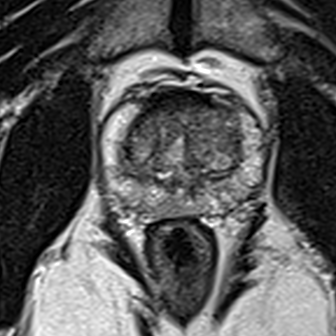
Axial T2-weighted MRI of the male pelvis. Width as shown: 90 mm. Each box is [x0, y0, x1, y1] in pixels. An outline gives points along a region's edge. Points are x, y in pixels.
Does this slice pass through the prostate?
Yes.
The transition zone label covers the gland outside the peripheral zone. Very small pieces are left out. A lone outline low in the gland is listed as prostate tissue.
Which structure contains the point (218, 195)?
The peripheral zone.
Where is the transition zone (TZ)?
Outline 171,98 212,100 235,115 240,155 225,176 166,186 133,170 131,125.
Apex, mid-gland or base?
Mid-gland.